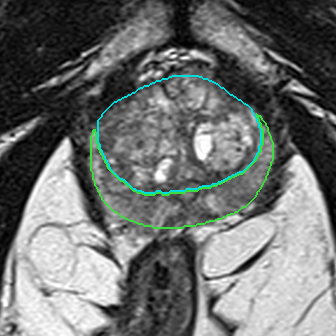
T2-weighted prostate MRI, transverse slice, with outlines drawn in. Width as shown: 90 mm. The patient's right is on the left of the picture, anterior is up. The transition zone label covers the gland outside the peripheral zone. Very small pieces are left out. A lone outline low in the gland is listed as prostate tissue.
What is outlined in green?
The peripheral zone.
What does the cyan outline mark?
The transition zone (TZ).
The gland measures 49 mm transverse by 41 mm anteroposterior on this slice. The transition zone makes up about 70% of the gland's cross-section.